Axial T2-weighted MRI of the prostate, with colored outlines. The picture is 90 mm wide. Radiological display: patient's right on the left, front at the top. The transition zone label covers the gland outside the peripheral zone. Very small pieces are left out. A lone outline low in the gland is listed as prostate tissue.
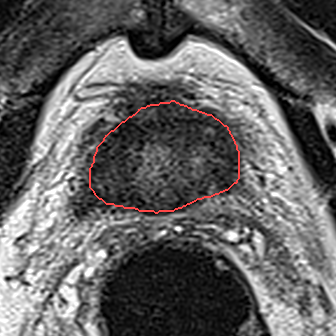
{"red": "transition zone (TZ)"}